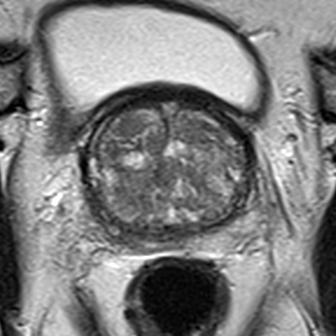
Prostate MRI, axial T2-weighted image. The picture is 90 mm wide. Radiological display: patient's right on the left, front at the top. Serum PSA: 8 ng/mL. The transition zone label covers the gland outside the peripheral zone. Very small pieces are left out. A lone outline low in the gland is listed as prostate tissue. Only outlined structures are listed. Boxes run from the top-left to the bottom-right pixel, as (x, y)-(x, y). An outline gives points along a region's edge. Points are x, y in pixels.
- Level: mid-gland.
- Peripheral zone: outline (251, 178) (256, 226) (247, 235) (228, 245) (145, 249) (122, 240) (105, 228) (102, 221) (105, 212) (127, 228) (162, 238) (197, 235) (220, 221) (238, 205).
- Position of the transition zone: box (86, 95)-(249, 238).
- About 85% of the gland's area here is transition zone.